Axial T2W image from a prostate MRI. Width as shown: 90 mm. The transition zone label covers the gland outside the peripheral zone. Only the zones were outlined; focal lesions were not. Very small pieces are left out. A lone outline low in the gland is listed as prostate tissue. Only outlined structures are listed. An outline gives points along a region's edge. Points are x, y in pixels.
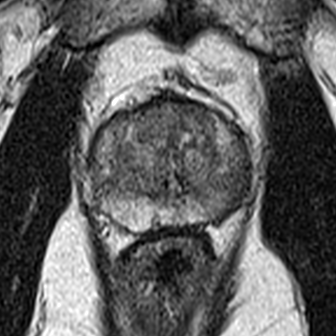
- The slice passes through the prostate at the mid-gland.
- Peripheral zone (PZ): outline 226,124 237,134 247,156 247,181 240,198 224,212 178,225 131,227 119,222 100,203 93,187 93,162 108,128 112,170 131,189 149,199 178,201 206,189 226,162 228,147 223,135.
- Transition zone (TZ): outline 149,100 194,102 224,122 229,159 207,190 179,202 148,200 111,171 111,129.
- The gland measures 41 mm transverse by 34 mm anteroposterior on this slice.
- About 60% of the gland's area here is transition zone.